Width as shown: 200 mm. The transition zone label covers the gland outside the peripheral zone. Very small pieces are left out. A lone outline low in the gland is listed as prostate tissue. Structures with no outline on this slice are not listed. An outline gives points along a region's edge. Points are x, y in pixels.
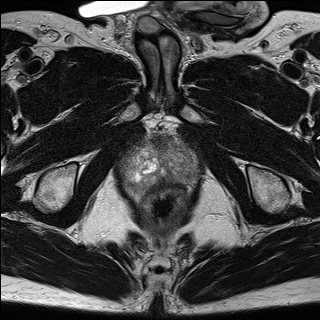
Axial T2-weighted MRI of the prostate. This slice is at the apex. The outlined prostate tissue is at outline 154,136 177,140 189,147 199,162 197,172 187,181 165,181 131,191 122,181 122,162 134,147.